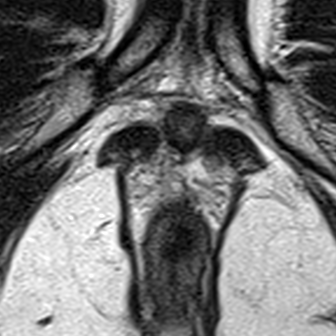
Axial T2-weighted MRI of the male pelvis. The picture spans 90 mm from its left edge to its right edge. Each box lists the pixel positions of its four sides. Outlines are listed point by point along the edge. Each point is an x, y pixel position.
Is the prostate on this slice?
No. The slice lies below the apex of the gland.